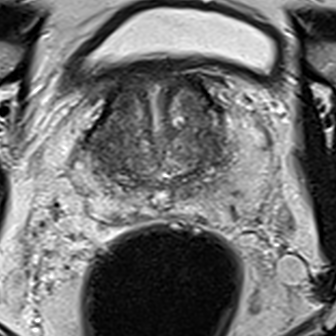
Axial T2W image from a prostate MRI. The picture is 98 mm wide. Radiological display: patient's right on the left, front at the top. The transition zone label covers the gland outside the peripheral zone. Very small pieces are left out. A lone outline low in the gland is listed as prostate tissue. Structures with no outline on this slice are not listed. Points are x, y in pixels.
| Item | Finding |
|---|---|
| Peripheral zone (PZ) | (244, 175) |
| Transition zone (TZ) | (159, 130) |
| Gland size | 58 x 44 mm (transverse x anteroposterior) |
| Peripheral zone signal | hyperintense to the transition zone |